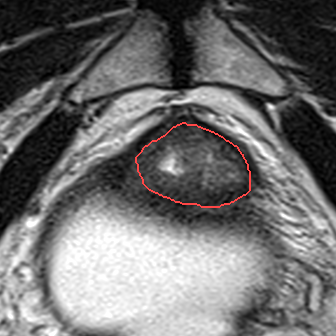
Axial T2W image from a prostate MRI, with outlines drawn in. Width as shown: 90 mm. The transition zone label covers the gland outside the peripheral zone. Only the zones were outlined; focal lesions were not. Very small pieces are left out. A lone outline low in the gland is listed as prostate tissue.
Outlined in red: the transition zone (TZ).
The slice passes through the prostate at the base.